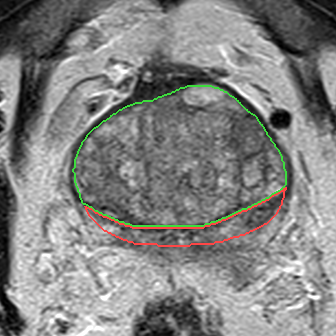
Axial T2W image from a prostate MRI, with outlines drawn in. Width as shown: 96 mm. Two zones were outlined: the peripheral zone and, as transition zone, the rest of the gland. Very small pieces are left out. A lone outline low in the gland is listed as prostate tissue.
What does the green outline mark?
The transition zone (TZ).
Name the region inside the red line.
The peripheral zone (PZ).
Level: mid-gland. The gland measures 61 mm transverse by 46 mm anteroposterior on this slice.